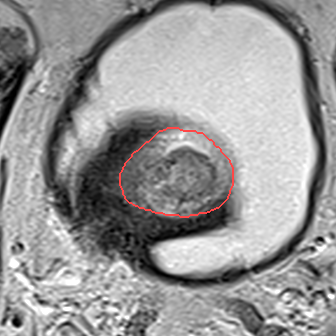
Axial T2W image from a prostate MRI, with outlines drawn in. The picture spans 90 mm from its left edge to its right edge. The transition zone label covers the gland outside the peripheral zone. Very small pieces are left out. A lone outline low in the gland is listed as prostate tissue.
Red: the transition zone (TZ).
The slice passes through the prostate at the base.